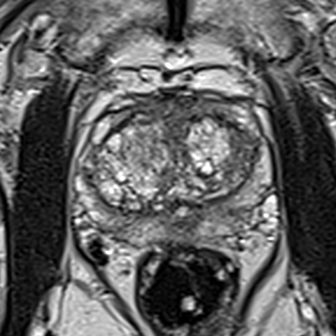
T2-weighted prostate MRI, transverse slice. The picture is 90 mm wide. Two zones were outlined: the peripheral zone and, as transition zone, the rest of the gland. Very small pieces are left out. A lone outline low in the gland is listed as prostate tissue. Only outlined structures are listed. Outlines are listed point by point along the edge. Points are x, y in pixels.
- The slice passes through the prostate at the mid-gland.
- Peripheral zone: outline 117,109 134,110 100,143 93,160 98,196 113,209 152,214 220,202 237,190 252,172 254,154 264,131 273,145 273,180 247,220 219,237 181,244 138,244 118,240 102,232 93,222 77,183 77,170 91,133 105,114.
- The transition zone (TZ) is at outline 175,97 254,107 265,129 252,173 213,205 152,214 108,207 93,180 98,145 136,107.